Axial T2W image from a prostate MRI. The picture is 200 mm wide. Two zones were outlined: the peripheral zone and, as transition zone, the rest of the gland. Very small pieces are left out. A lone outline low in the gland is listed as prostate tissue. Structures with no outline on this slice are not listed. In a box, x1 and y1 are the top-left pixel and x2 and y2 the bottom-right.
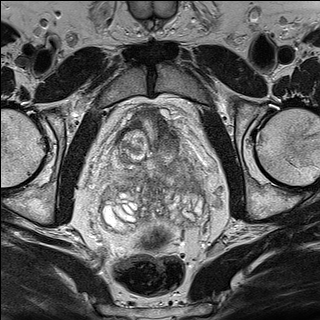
Findings: Level: base. Transition zone: box x1=116 y1=129 x2=177 y2=171.